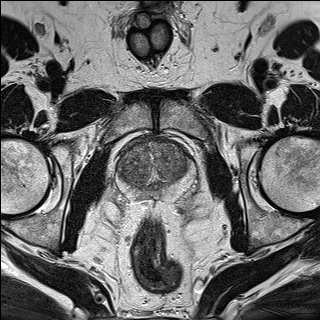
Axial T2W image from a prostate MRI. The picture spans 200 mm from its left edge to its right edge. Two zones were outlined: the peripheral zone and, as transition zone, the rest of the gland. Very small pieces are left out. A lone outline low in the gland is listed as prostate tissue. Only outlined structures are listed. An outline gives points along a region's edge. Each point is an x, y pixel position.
This slice is at the mid-gland. Peripheral zone: outline 190,158 196,169 195,179 188,191 178,200 172,202 153,199 142,201 131,200 120,191 117,185 117,173 129,185 141,190 157,190 164,188 177,180 185,172 189,165. Transition zone (TZ): outline 150,140 177,145 191,157 191,163 185,173 169,187 140,191 128,185 116,169 130,149. On this slice the prostate is 49 mm wide and 38 mm front to back. The peripheral zone has higher T2 signal than the transition zone.